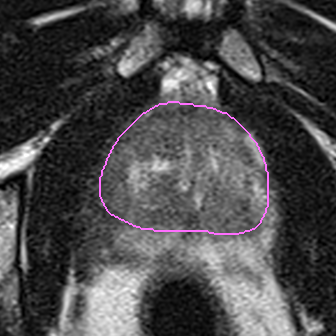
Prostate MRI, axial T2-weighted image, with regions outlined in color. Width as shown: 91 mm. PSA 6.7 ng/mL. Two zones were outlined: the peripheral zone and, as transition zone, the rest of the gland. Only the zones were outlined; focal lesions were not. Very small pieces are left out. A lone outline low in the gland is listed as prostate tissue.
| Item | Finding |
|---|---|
| Magenta | prostate tissue |
The slice passes through the prostate at the apex.